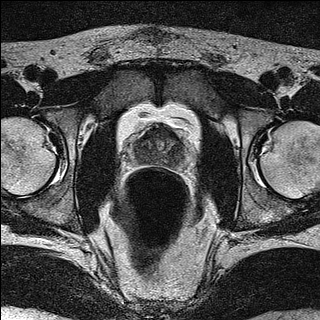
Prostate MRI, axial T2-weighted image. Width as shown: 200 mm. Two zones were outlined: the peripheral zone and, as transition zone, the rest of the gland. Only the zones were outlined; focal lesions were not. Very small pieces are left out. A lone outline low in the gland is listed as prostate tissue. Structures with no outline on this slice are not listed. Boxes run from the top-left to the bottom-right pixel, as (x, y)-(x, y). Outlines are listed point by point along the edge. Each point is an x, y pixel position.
- This slice is at the base.
- The peripheral zone (PZ) lies on both sides: on the right at outline (137, 140) (134, 146) (134, 152) (137, 161) (142, 166) (134, 166) (128, 160) (128, 148) (130, 144); on the left at outline (184, 146) (189, 151) (189, 164) (185, 171) (176, 172) (173, 169) (177, 168) (183, 162) (185, 158) (185, 149).
- Transition zone: box (134, 127)-(185, 169).
- On this slice the prostate is 38 mm wide and 28 mm front to back.
- About 85% of the gland's area here is transition zone.
- The peripheral zone has higher T2 signal than the transition zone.